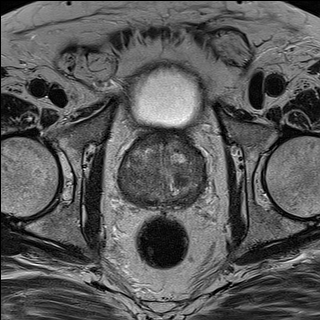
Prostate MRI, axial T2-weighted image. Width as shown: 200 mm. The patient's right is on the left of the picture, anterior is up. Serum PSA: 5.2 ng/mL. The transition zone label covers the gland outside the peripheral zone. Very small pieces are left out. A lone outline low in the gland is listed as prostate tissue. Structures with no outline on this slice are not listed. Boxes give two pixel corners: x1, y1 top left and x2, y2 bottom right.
- Position of the transition zone (TZ): box x1=120 y1=135 x2=203 y2=205.